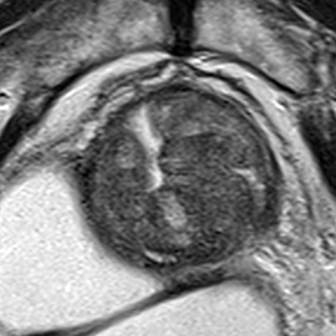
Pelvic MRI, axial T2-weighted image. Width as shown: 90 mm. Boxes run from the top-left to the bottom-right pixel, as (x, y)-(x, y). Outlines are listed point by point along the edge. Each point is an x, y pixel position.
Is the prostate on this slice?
Yes.
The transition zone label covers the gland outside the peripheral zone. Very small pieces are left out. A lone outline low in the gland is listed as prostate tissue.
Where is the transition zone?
Box (93, 94)-(268, 259).